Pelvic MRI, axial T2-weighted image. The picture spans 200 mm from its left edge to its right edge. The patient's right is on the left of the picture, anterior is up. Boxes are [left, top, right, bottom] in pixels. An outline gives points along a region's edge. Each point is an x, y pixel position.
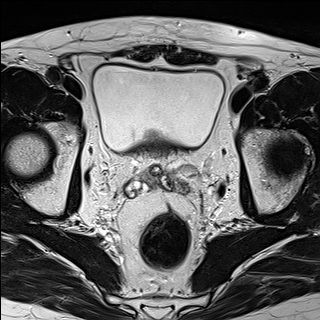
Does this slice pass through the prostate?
This slice does not pass through the prostate. The slice lies above the base of the gland.